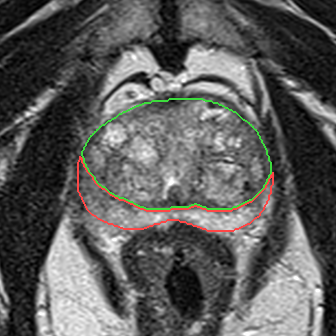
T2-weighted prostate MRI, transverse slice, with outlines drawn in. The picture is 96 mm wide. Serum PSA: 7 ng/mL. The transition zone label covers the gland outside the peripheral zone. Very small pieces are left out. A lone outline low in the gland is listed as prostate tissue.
Red: the peripheral zone (PZ). Green: the transition zone.
About 80% of the gland's area here is transition zone.